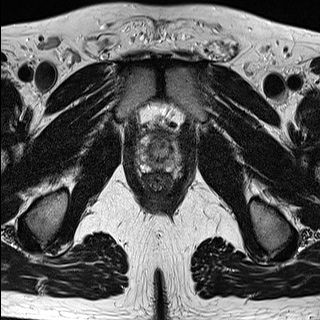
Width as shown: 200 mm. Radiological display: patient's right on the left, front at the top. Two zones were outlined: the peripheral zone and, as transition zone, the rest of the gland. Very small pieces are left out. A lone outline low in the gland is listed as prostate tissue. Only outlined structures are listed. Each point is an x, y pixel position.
Findings: Axial T2W image from a prostate MRI. The slice passes through the prostate at the apex. Position of the peripheral zone (PZ): (145, 146). The transition zone is at (160, 149).